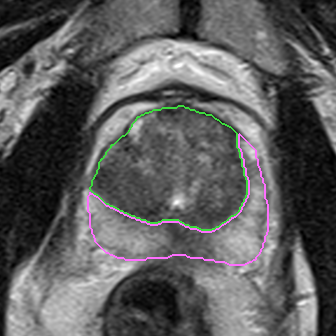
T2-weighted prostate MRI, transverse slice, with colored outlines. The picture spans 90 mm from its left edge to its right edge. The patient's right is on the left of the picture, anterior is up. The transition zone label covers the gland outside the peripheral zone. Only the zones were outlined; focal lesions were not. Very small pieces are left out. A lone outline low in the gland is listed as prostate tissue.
The magenta line outlines the peripheral zone. Outlined in green: the transition zone.
The slice passes through the prostate at the mid-gland. The gland measures 49 mm transverse by 43 mm anteroposterior on this slice. About 65% of the gland's area here is transition zone. The peripheral zone has higher T2 signal than the transition zone.